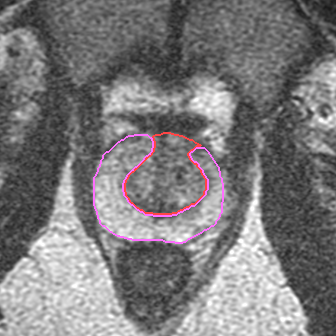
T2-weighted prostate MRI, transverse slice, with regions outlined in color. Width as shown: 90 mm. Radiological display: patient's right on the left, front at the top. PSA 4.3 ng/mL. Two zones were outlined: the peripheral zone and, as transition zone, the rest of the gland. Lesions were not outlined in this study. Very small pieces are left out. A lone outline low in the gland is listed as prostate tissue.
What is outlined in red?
The transition zone.
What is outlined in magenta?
The peripheral zone.
The gland measures 35 mm transverse by 30 mm anteroposterior on this slice. The transition zone makes up about 40% of the gland's cross-section. The peripheral zone has higher T2 signal than the transition zone.